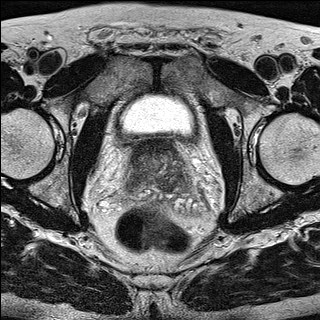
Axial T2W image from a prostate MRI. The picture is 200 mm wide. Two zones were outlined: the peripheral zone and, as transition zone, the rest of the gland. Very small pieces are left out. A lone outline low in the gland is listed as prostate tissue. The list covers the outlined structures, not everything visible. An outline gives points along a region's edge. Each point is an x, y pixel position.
This slice is at the base. Position of the transition zone: outline (151, 139) (169, 145) (182, 160) (184, 176) (172, 190) (156, 185) (135, 190) (127, 183) (134, 152).